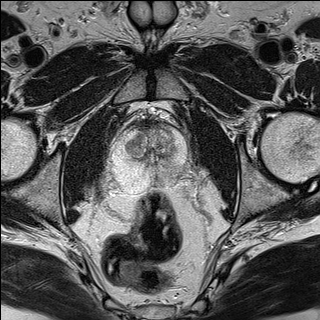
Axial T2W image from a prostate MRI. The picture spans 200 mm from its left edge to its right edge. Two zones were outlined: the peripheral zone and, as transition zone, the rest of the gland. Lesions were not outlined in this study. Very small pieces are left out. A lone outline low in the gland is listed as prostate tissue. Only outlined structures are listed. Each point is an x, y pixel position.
Findings: This slice is at the mid-gland. Position of the peripheral zone (PZ): (132, 175). Transition zone: (151, 143). The peripheral zone is hyperintense to the transition zone.